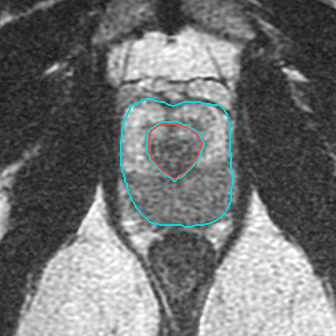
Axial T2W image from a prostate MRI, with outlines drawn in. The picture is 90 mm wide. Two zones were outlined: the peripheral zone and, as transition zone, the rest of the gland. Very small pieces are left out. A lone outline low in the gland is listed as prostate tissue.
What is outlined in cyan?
The peripheral zone (PZ).
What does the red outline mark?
The transition zone.
This slice is at the apex. On this slice the prostate is 30 mm wide and 35 mm front to back.